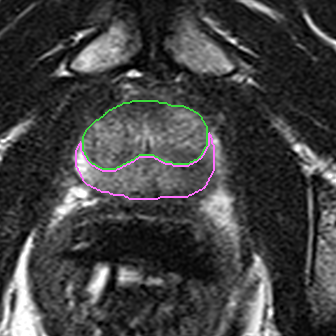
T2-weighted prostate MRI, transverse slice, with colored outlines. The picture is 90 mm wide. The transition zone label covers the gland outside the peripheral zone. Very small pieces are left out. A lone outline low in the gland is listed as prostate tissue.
- Outlined in magenta: the peripheral zone.
- Green: the transition zone (TZ).
The gland measures 38 mm transverse by 27 mm anteroposterior on this slice.